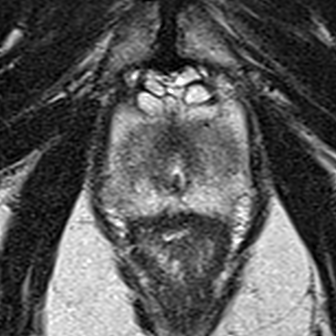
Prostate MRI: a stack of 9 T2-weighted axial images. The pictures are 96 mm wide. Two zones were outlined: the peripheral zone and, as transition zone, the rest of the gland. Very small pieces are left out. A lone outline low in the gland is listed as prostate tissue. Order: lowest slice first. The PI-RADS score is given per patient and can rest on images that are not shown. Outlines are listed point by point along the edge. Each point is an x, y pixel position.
Picture 1, apex. Position of the peripheral zone: outline (183, 119) (210, 121) (238, 140) (247, 166) (242, 190) (208, 209) (130, 204) (111, 170) (113, 145) (145, 121), except outline (167, 130) (191, 137) (203, 158) (198, 179) (180, 195) (158, 191) (146, 174) (148, 149).
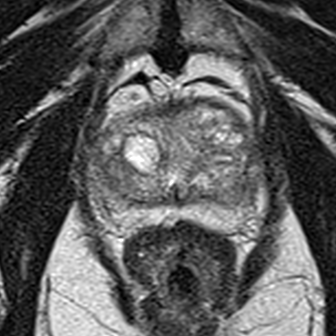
Picture 2, apex. The peripheral zone is at outline (90, 154) (101, 176) (111, 186) (135, 203) (156, 208) (207, 201) (220, 194) (235, 192) (247, 185) (264, 165) (268, 172) (268, 190) (261, 209) (247, 223) (228, 230) (202, 227) (183, 219) (168, 219) (140, 227) (125, 225) (107, 218) (94, 205) (85, 181).
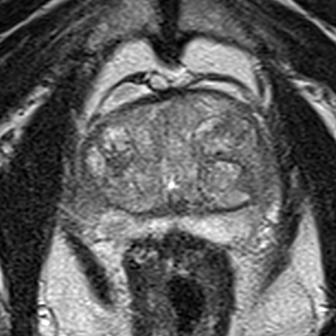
Picture 3, mid-gland. Position of the peripheral zone: outline (80, 150) (81, 164) (88, 180) (111, 203) (141, 216) (177, 212) (209, 216) (233, 212) (261, 199) (276, 184) (274, 201) (263, 221) (241, 236) (220, 238) (178, 225) (166, 225) (137, 234) (117, 234) (90, 221) (75, 197) (72, 169).
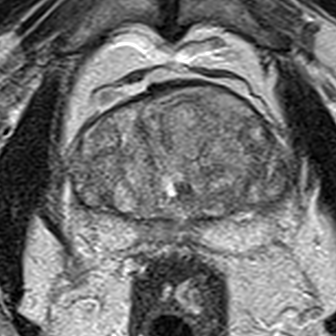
Picture 4, mid-gland. Peripheral zone: outline (291, 184) (292, 200) (278, 234) (245, 252) (196, 243) (111, 243) (85, 227) (70, 200) (71, 192) (94, 210) (136, 221) (211, 221) (273, 201).
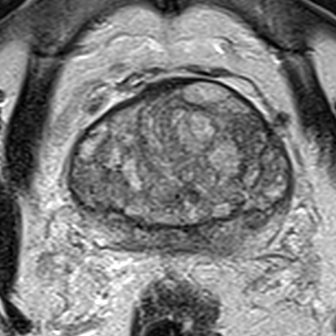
Picture 5, mid-gland. The peripheral zone is at outline (287, 193) (283, 211) (272, 227) (248, 240) (223, 247) (126, 245) (101, 234) (81, 209) (82, 206) (100, 214) (118, 216) (146, 227) (218, 225) (257, 212) (275, 203).
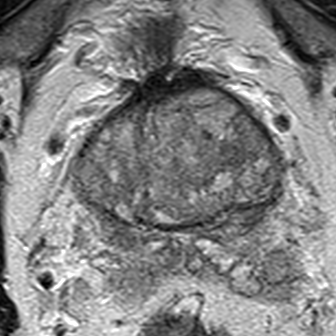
Picture 6. The transition zone (TZ) is at outline (192, 86) (228, 96) (261, 125) (280, 170) (270, 196) (243, 216) (184, 231) (111, 222) (91, 208) (78, 164) (96, 129) (134, 100).
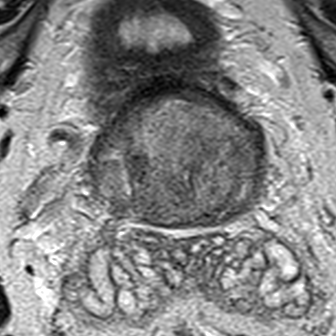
Picture 7. Transition zone (TZ): outline (176, 92) (208, 97) (249, 124) (265, 151) (260, 185) (240, 208) (207, 222) (139, 222) (102, 199) (92, 154) (122, 108).
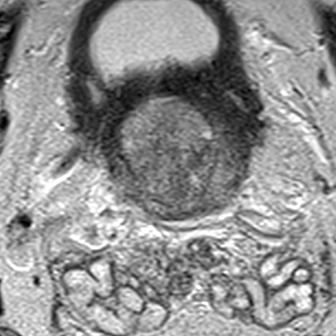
Picture 8, base. Transition zone (TZ): outline (156, 97) (196, 101) (229, 138) (231, 185) (201, 213) (150, 213) (124, 195) (113, 170) (111, 140) (122, 115).
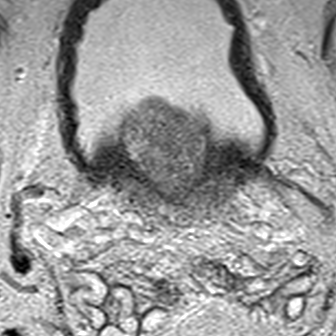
Picture 9, base. The transition zone (TZ) is at outline (154, 97) (178, 103) (205, 136) (203, 165) (179, 190) (150, 182) (124, 143) (131, 110).
{"gland": "63 x 48 mm (transverse x anteroposterior) at its widest", "transition zone": "about 85% of the outlined gland", "peripheral zone": "about 15% of the outlined gland", "PI-RADS": "2 (clinically significant cancer unlikely)"}